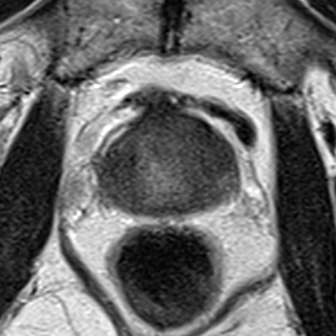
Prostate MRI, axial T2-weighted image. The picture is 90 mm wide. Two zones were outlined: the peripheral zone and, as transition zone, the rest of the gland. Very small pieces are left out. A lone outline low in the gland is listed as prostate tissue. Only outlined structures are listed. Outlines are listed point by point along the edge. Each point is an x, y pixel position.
Transition zone (TZ): outline (154, 114) (192, 116) (226, 140) (238, 183) (221, 207) (138, 216) (103, 191) (97, 168) (107, 149).